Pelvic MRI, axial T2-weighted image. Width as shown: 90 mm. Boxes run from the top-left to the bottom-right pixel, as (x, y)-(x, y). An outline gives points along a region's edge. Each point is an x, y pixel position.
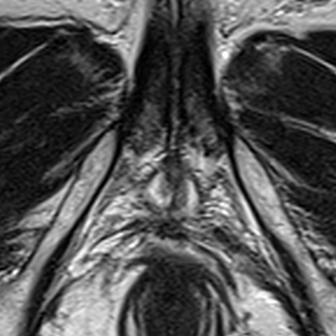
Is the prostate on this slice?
This slice does not pass through the prostate. The slice is inferior to the prostate apex.